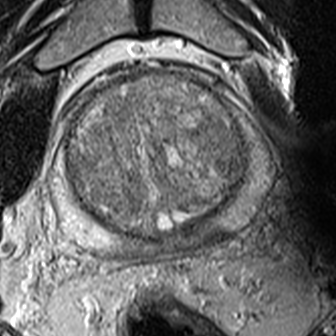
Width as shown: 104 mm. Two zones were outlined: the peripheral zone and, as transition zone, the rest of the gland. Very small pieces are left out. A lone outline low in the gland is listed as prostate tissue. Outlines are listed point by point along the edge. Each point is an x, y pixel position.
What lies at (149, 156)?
The transition zone.
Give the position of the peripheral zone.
Outline (219, 96) (233, 103) (255, 127) (272, 158) (274, 171) (271, 186) (239, 228) (189, 248) (117, 257) (80, 246) (58, 226) (50, 172) (67, 134) (68, 177) (76, 197) (99, 220) (119, 232) (131, 236) (165, 236) (190, 228) (220, 206) (241, 179) (245, 147) (231, 113).
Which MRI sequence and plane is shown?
Axial T2-weighted MRI of the prostate.
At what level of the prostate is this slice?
Mid-gland.